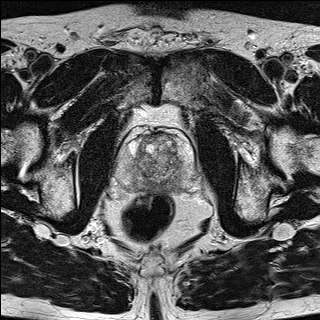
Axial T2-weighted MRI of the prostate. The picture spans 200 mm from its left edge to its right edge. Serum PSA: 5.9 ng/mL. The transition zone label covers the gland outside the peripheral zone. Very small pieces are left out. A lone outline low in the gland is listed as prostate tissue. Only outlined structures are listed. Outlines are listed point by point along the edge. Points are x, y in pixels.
Level: mid-gland. The peripheral zone is at outline 169,133 185,140 195,151 196,170 191,185 175,193 132,192 125,189 117,179 116,165 125,146 140,136 142,141 136,162 138,172 145,179 154,182 166,182 177,174 180,165 179,151 175,140. Position of the transition zone (TZ): outline 154,131 169,133 179,150 179,171 167,183 148,181 136,171 141,135. On this slice the prostate is 50 mm wide and 38 mm front to back. The transition zone makes up about 45% of the gland's cross-section.